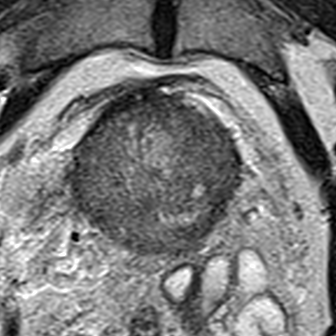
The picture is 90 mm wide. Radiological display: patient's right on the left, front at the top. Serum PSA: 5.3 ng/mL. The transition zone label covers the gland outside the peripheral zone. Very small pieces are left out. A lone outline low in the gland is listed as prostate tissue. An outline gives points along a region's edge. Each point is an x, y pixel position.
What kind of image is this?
Axial T2-weighted MRI of the prostate.
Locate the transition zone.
Outline 145,93 198,107 227,131 239,158 225,212 180,251 113,237 77,188 88,130 120,100.